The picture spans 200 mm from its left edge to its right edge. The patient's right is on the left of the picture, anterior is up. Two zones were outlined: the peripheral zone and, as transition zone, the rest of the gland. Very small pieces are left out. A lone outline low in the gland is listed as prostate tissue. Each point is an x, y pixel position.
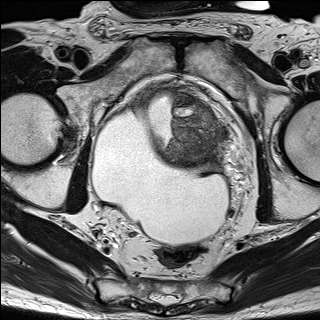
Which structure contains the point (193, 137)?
The transition zone.
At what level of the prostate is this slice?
Base.
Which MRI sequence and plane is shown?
Prostate MRI, axial T2-weighted image.